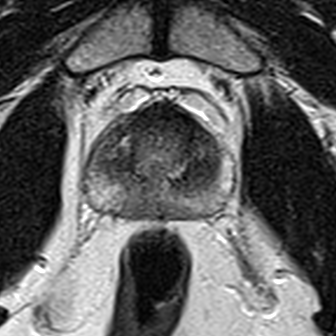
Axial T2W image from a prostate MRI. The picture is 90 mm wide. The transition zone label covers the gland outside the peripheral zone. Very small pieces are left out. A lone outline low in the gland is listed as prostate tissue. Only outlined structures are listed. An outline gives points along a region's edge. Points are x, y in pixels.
Level: mid-gland. Peripheral zone: outline 114,126 109,148 115,168 137,184 181,195 202,188 213,177 220,161 221,140 236,161 236,190 229,207 210,219 120,216 97,207 87,195 87,166 94,147. Transition zone: outline 151,100 184,108 221,138 221,162 204,189 155,192 114,170 114,125. On this slice the prostate is 40 mm wide and 31 mm front to back. The peripheral zone has higher T2 signal than the transition zone.